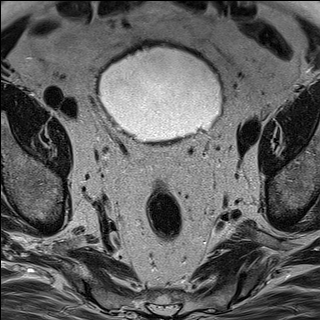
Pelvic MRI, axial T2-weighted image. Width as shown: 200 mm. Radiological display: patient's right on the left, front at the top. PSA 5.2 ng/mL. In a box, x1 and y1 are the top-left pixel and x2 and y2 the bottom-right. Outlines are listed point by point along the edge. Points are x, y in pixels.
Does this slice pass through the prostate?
No. The slice is superior to the prostate base.